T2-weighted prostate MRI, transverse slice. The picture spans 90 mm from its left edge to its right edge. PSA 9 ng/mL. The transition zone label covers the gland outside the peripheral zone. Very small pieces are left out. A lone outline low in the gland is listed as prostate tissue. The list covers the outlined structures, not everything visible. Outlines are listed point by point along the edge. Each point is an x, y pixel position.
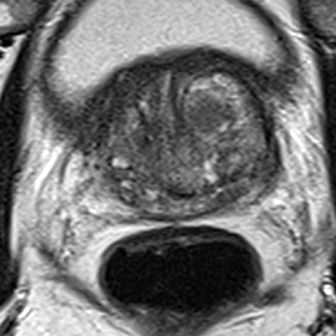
{"transition zone": "outline (187, 71) (222, 71) (247, 85) (265, 116) (265, 143) (253, 175) (226, 197) (157, 205) (123, 185) (110, 125) (142, 83)"}